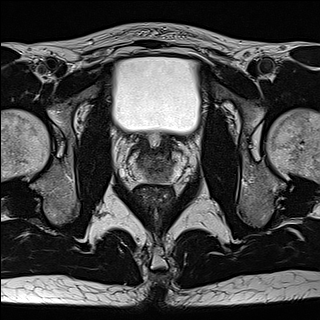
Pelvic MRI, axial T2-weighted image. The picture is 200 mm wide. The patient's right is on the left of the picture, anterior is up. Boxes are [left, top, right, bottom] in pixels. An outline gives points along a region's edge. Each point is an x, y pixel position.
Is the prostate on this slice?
Yes.
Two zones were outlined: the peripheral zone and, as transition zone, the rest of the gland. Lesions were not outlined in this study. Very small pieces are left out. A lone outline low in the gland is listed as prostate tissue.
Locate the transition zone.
(156, 163).
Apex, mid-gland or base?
Base.
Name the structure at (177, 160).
The peripheral zone (PZ).